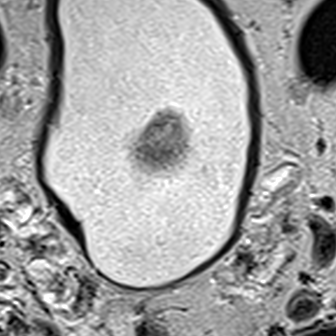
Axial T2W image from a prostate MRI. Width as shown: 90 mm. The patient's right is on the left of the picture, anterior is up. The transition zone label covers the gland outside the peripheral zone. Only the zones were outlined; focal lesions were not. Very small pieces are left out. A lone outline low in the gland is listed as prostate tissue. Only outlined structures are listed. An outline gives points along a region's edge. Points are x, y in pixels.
This slice is at the base. Transition zone (TZ): outline 169,122 177,125 179,135 172,147 158,150 151,144 151,137 161,124.